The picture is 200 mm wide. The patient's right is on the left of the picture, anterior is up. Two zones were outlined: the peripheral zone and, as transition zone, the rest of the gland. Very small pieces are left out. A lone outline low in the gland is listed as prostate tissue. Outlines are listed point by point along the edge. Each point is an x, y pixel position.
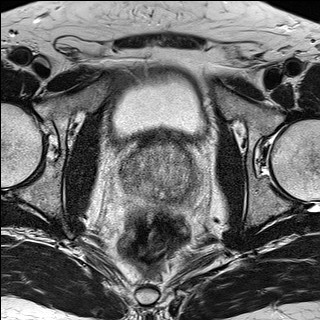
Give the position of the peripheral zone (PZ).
Outline 126,162 121,174 121,179 125,190 132,195 153,196 162,200 173,199 179,196 188,186 191,177 191,166 198,185 197,195 188,206 173,210 127,202 119,197 113,184 116,170.
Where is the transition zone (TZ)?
Outline 168,143 178,145 191,162 186,190 169,200 127,193 121,173 128,159 150,146.
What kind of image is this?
Axial T2W image from a prostate MRI.